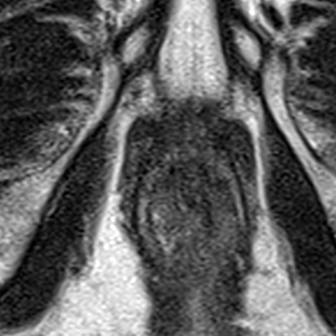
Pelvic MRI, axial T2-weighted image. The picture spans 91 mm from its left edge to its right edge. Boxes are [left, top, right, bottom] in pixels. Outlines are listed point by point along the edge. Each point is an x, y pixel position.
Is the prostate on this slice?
The prostate is not on this slice. The slice is inferior to the prostate apex.